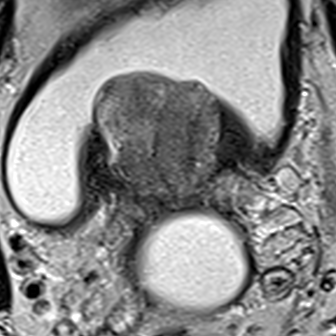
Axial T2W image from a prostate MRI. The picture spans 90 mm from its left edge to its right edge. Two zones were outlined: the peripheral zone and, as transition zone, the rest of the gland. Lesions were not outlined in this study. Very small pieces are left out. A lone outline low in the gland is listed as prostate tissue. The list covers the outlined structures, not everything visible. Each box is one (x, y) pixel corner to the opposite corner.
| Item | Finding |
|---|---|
| Transition zone (TZ) | box (95, 72) to (219, 198) |